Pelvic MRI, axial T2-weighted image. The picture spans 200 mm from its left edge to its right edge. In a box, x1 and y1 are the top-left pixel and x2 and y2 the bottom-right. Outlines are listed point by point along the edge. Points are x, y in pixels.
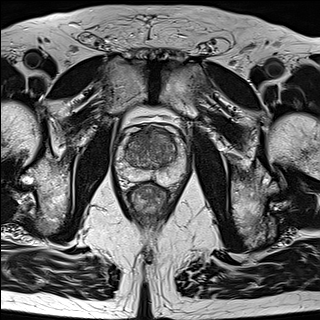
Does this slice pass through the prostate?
Yes.
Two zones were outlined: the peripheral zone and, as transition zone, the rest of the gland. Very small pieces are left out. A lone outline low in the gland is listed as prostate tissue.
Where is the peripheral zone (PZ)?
Outline 171,134 183,144 186,156 185,172 177,183 164,186 152,180 130,181 120,174 116,158 125,139 132,135 125,150 127,161 135,167 153,170 167,165 175,157 177,147.
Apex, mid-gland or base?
Mid-gland.
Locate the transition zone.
Box x1=125 y1=129 x2=177 y2=170.